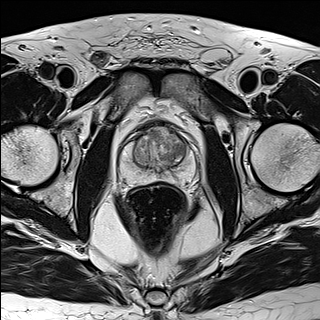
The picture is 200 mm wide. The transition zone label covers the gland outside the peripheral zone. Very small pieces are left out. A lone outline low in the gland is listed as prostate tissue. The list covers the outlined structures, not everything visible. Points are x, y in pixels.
Prostate MRI, axial T2-weighted image. This slice is at the mid-gland. Peripheral zone (PZ): (132, 173). Transition zone (TZ): (156, 151). On this slice the prostate is 48 mm wide and 33 mm front to back. The peripheral zone is hyperintense to the transition zone.